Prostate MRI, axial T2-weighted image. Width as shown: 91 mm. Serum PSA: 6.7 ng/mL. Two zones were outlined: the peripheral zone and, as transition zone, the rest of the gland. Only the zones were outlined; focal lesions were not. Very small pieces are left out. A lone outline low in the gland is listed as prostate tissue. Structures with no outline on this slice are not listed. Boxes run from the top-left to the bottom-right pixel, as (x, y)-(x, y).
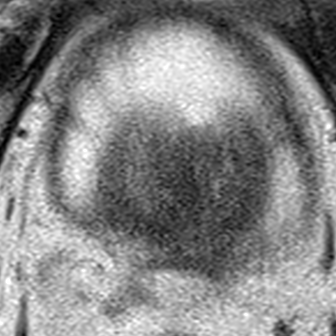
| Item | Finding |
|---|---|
| Level | base |
| Transition zone (TZ) | box (131, 138)-(244, 230) |